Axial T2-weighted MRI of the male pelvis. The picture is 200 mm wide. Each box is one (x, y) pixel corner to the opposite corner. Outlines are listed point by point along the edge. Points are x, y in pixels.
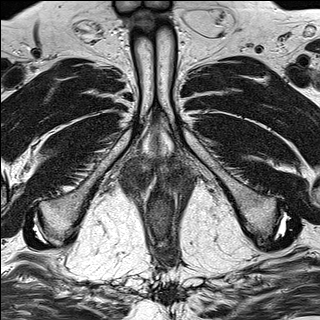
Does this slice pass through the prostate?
This slice does not pass through the prostate. The slice lies below the apex of the gland.